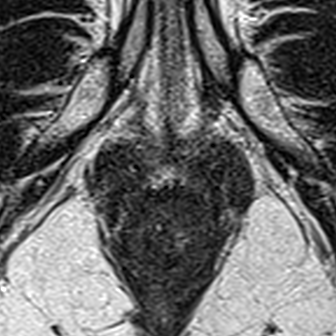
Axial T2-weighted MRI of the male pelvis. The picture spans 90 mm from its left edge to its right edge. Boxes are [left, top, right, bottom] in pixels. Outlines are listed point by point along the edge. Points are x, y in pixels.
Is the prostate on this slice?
No. The slice lies below the apex of the gland.